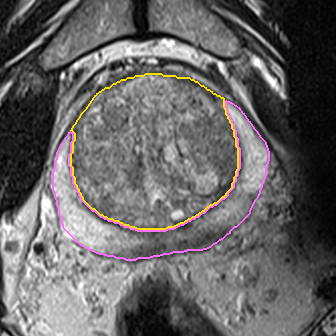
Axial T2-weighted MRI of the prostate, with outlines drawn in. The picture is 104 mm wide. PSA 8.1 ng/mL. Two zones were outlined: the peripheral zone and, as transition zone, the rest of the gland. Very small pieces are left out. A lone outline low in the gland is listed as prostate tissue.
{"magenta": "peripheral zone", "yellow": "transition zone"}